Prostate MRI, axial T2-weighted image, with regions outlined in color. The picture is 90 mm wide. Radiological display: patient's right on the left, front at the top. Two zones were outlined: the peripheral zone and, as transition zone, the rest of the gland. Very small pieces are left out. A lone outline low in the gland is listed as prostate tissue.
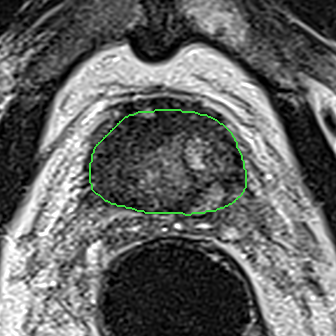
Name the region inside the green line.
The transition zone.
The slice passes through the prostate at the base.